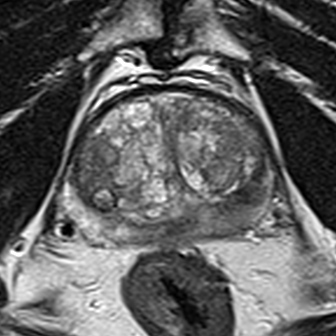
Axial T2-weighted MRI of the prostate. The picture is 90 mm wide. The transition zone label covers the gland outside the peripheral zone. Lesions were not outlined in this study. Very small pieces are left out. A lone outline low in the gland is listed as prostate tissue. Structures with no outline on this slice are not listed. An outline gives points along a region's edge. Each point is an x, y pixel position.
{"level": "mid-gland", "peripheral zone (PZ)": "outline (263, 152) (274, 171) (274, 188) (260, 218) (238, 233) (219, 235) (196, 247) (106, 249) (80, 237) (64, 209) (64, 178) (73, 160) (78, 159) (78, 178) (83, 190) (94, 203) (116, 217) (201, 217) (238, 200) (255, 183)", "transition zone (TZ)": "outline (162, 87) (208, 92) (244, 111) (261, 136) (261, 172) (240, 201) (202, 218) (115, 218) (82, 191) (79, 149) (112, 104)", "gland size": "56 x 43 mm (transverse x anteroposterior)", "transition zone share": "about 70% of the gland's area"}